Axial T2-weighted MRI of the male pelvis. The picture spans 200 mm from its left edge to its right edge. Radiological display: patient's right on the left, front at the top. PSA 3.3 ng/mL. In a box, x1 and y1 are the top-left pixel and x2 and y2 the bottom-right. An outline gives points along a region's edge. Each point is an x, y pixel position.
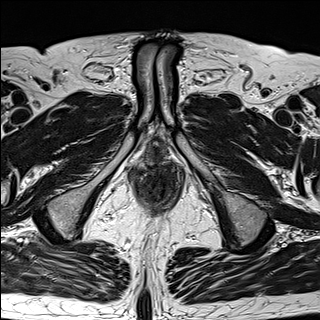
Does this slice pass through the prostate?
No. The slice lies below the apex of the gland.